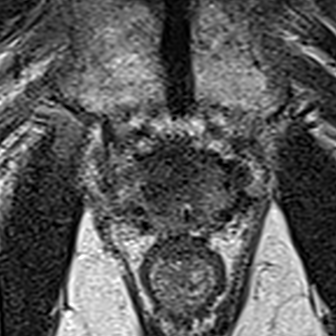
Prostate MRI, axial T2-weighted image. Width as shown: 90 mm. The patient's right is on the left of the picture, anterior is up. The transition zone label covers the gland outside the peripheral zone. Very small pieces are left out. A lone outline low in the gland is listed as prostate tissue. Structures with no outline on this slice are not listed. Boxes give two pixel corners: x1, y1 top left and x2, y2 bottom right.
Findings: Level: apex. Position of the outlined prostate tissue: box x1=134 y1=145 x2=237 y2=229.